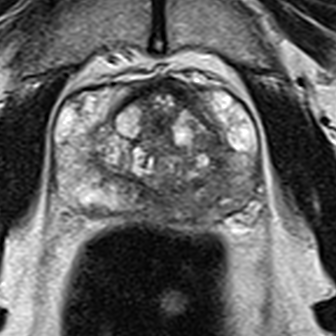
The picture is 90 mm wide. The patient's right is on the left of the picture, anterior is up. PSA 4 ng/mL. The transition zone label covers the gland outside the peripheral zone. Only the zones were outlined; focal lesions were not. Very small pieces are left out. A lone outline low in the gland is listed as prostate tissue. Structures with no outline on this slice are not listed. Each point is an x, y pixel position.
- Axial T2-weighted MRI of the prostate.
- The peripheral zone is at (83, 184).
- Position of the transition zone: (154, 139).
- The gland measures 55 mm transverse by 38 mm anteroposterior on this slice.
- The peripheral zone has higher T2 signal than the transition zone.